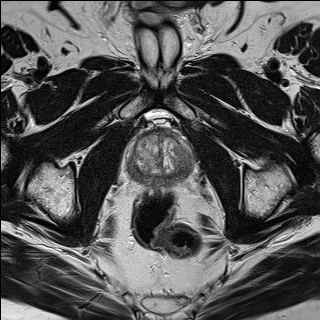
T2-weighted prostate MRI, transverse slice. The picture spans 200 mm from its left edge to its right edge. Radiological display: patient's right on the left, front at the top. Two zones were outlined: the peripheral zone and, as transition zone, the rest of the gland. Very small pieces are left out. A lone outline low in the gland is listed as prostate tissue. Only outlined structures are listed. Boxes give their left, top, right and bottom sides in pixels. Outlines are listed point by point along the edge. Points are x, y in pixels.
Position of the peripheral zone (PZ): outline (173, 133) (179, 134) (191, 148) (192, 168) (190, 172) (179, 181) (171, 184) (146, 184) (135, 178) (129, 171) (127, 164) (128, 149) (134, 140) (137, 140) (137, 143) (134, 151) (134, 162) (137, 169) (143, 175) (149, 178) (165, 178) (172, 176) (179, 170) (183, 160) (183, 150) (179, 141). The transition zone (TZ) is at box left=134, top=128, right=183, bottom=178. On this slice the prostate is 41 mm wide and 35 mm front to back.